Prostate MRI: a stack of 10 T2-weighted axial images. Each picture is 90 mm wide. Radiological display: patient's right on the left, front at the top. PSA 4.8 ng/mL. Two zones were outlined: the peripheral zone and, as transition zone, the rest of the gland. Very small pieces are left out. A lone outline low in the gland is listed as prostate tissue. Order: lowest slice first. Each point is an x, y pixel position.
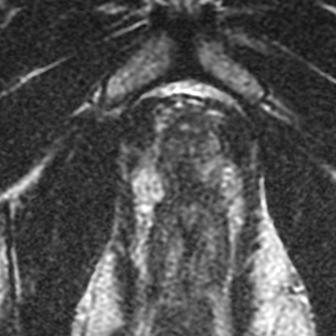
Picture 1, apex. Outlined prostate tissue: (187, 136).
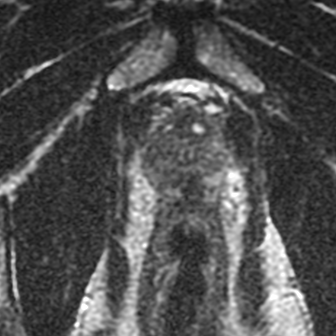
Picture 2, apex. Position of the outlined prostate tissue: (188, 144).
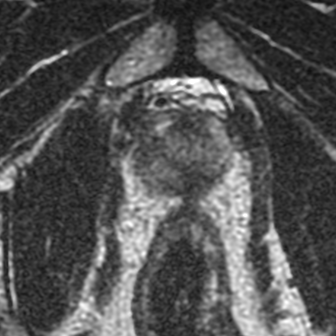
Picture 3, apex. The outlined prostate tissue is at (185, 152).
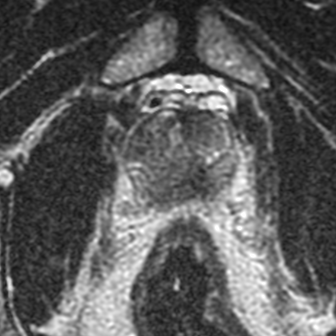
Picture 4. The transition zone is at (182, 156).
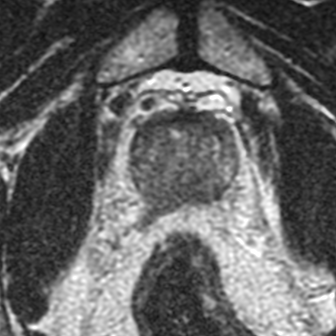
Picture 5. Transition zone: (179, 158).
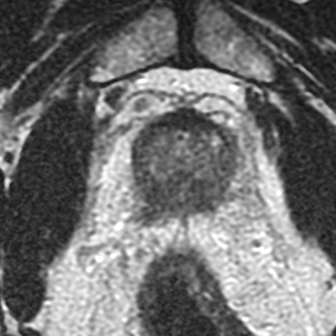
Picture 6. The transition zone is at (183, 160).
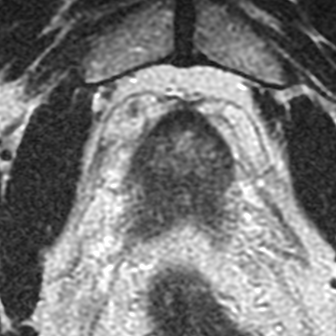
Picture 7. The transition zone is at (183, 160).
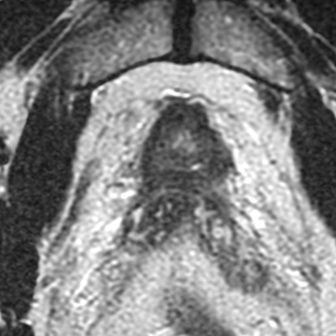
Picture 8, base. The transition zone is at (183, 148).
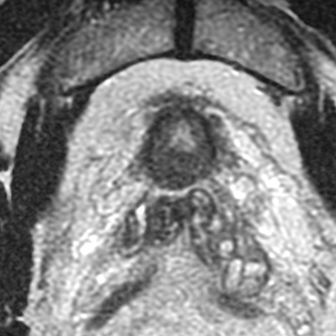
Picture 9, base. The transition zone is at (182, 145).
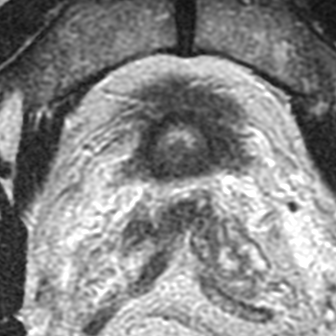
Picture 10, base. Transition zone: (182, 147).
- At its widest the gland measures about 27 mm transverse by 24 mm anteroposterior.